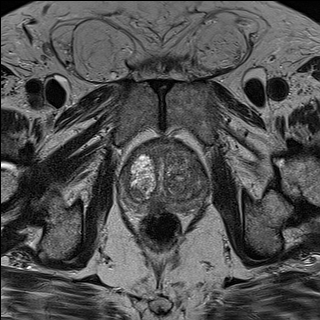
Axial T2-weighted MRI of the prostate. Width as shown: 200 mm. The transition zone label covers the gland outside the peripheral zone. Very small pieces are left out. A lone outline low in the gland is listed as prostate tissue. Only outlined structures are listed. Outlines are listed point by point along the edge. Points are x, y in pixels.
- Peripheral zone: outline (120, 179) (125, 185) (125, 190) (128, 196) (136, 202) (146, 202) (158, 198) (169, 200) (182, 200) (192, 198) (207, 186) (203, 200) (200, 204) (192, 209) (185, 211) (173, 211) (167, 208) (161, 208) (153, 212) (141, 213) (132, 210) (124, 202) (120, 190).
- The transition zone is at outline (160, 139) (175, 140) (190, 148) (204, 168) (207, 185) (193, 198) (135, 202) (125, 191) (122, 171) (135, 151).
- On this slice the prostate is 54 mm wide and 46 mm front to back.